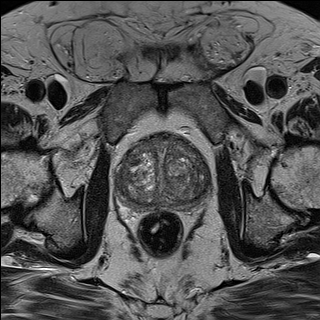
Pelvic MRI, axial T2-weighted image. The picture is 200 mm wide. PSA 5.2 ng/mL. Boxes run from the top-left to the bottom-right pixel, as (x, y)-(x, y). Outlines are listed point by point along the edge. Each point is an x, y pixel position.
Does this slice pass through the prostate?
Yes.
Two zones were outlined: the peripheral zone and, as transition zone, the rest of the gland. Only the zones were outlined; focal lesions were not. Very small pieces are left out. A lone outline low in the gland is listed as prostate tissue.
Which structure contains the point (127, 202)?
The peripheral zone.
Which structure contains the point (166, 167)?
The transition zone.